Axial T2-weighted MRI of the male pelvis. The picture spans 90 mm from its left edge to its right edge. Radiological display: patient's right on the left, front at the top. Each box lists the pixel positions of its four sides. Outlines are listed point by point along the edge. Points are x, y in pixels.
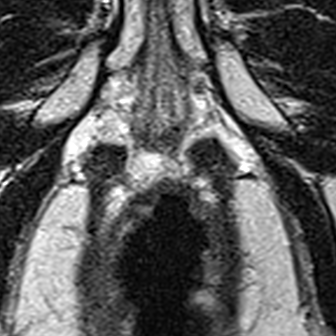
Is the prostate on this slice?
No. The slice is inferior to the prostate apex.